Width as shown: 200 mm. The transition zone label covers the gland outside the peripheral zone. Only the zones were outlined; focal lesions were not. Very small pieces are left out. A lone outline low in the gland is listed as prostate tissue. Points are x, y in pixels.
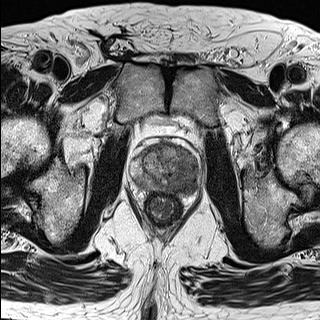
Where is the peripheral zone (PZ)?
(185, 183).
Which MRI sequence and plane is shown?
Axial T2-weighted MRI of the prostate.
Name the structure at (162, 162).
The transition zone (TZ).